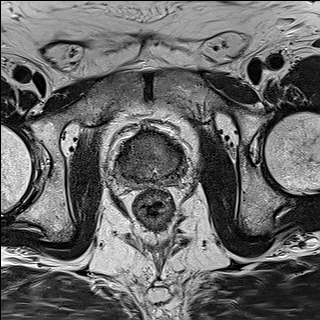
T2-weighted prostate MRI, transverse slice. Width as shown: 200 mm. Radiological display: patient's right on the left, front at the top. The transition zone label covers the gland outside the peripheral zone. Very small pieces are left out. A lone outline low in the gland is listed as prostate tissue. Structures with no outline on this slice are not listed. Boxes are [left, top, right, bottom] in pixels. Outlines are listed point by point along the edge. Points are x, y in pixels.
Findings: This slice is at the mid-gland. Peripheral zone: outline 182,158 185,158 189,164 184,178 178,183 163,189 156,191 132,190 125,187 115,180 113,170 119,160 123,171 129,176 144,182 155,182 162,180 171,175 178,168. The transition zone (TZ) is at box [120, 130, 181, 182].